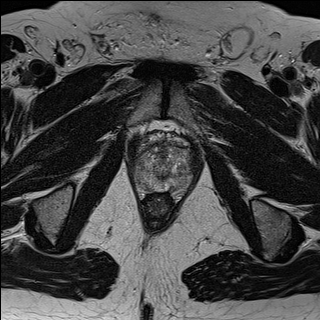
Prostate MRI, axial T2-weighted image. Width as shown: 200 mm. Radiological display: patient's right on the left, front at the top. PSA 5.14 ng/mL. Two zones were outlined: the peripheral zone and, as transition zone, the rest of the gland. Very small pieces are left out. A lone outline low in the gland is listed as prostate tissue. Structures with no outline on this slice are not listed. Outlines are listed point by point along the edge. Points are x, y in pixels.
The peripheral zone is at outline 172,146 182,147 189,154 191,167 186,179 176,188 166,191 149,192 142,189 134,176 138,158 151,150 149,161 152,171 157,177 164,178 170,173 174,162. Transition zone: outline 161,145 171,145 174,151 171,172 162,179 153,174 149,162 150,149. The gland measures 36 mm transverse by 29 mm anteroposterior on this slice. About 30% of the gland's area here is transition zone.